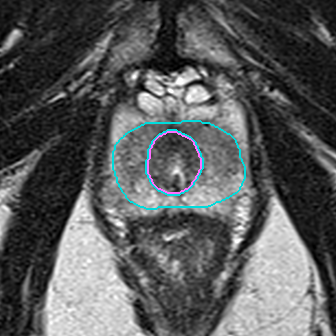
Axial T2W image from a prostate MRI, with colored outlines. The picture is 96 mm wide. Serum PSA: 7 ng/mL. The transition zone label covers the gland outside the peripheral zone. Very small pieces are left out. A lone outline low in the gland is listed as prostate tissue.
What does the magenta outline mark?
The transition zone.
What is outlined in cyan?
The peripheral zone.
Level: apex. The peripheral zone is hyperintense to the transition zone.